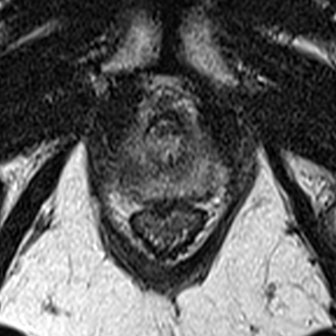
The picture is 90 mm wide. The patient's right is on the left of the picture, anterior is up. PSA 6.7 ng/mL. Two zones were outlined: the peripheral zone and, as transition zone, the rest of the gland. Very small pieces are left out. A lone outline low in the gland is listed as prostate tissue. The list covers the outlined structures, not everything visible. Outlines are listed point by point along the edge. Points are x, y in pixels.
Prostate MRI, axial T2-weighted image. This slice is at the apex. The peripheral zone is at outline 149,110 141,134 141,154 157,168 167,168 183,159 190,146 187,114 201,119 215,154 215,170 203,184 183,195 165,196 136,188 118,172 115,152 120,135. Transition zone (TZ): outline 165,105 187,110 190,147 179,163 156,168 143,160 141,133 153,107.